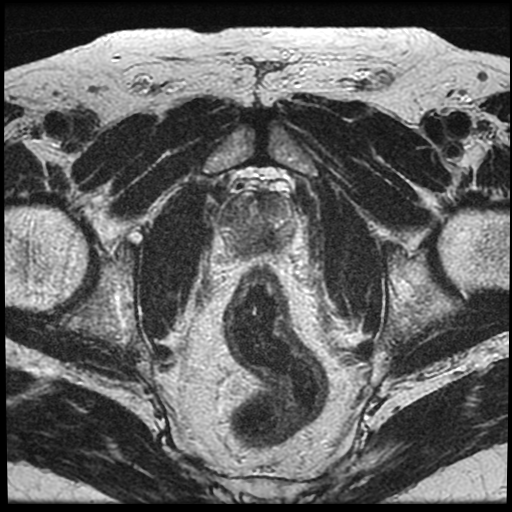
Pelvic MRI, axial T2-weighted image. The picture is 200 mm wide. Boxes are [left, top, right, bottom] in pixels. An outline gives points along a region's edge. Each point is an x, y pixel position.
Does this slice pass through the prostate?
Yes.
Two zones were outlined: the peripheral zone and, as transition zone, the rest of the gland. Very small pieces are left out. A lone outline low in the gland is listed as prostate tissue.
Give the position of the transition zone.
Outline 265,192 289,201 291,232 274,250 239,251 224,234 225,211 239,197.